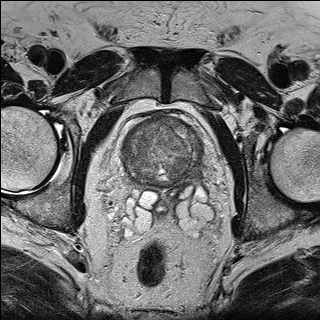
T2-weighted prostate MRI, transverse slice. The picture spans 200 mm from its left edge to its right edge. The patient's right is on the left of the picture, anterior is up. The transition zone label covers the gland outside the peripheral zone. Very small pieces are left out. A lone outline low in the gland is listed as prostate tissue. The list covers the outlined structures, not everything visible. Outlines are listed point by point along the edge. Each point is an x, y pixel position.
Findings: Position of the transition zone (TZ): outline (162, 114) (191, 125) (202, 142) (195, 169) (168, 187) (140, 182) (123, 159) (124, 142) (131, 130) (141, 121).